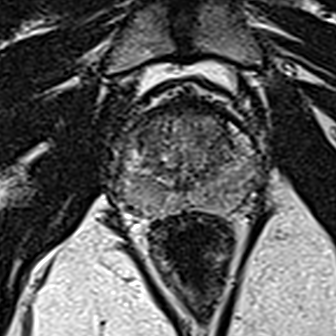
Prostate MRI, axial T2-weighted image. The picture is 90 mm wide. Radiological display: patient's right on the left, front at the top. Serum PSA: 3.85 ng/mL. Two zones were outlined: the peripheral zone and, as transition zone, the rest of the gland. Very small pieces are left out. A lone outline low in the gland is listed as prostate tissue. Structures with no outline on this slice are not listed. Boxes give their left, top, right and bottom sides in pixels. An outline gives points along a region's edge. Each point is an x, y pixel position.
Findings: Level: mid-gland. The peripheral zone is at outline (216, 115) (245, 128) (253, 142) (255, 179) (239, 204) (229, 212) (175, 208) (162, 215) (138, 215) (127, 210) (115, 186) (115, 162) (125, 142) (140, 129) (143, 162) (150, 174) (172, 191) (184, 191) (198, 184) (220, 155). The transition zone is at box left=141, top=112, right=220, bottom=191. The gland measures 38 mm transverse by 28 mm anteroposterior on this slice. About 45% of the gland's area here is transition zone. The peripheral zone is hyperintense to the transition zone.